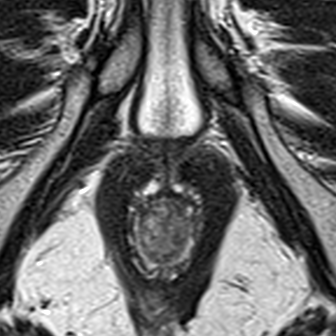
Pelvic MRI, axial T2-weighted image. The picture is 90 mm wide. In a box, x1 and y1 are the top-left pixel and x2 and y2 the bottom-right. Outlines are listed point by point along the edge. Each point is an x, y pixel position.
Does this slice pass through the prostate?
No. The slice lies below the apex of the gland.